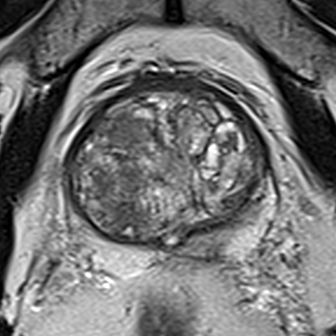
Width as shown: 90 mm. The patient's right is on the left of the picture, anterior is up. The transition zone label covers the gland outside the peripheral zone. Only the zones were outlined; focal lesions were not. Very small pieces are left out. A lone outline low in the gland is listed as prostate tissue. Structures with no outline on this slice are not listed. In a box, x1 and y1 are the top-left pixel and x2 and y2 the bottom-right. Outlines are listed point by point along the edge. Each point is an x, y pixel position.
Axial T2W image from a prostate MRI. This slice is at the mid-gland. Position of the peripheral zone: outline 272,173 278,196 278,210 273,225 257,248 240,258 184,258 116,277 108,274 92,258 68,227 69,199 107,237 131,244 181,246 199,235 230,225 248,204 264,177. Transition zone: box x1=68 y1=81 x2=271 y2=246. The peripheral zone is hyperintense to the transition zone.